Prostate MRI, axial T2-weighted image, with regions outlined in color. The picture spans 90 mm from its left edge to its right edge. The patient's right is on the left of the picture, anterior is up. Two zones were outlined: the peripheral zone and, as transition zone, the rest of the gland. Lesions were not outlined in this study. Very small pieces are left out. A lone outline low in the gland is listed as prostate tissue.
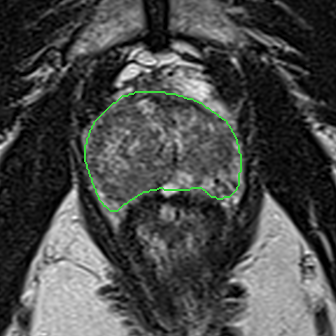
The green line outlines prostate tissue.
This slice is at the apex.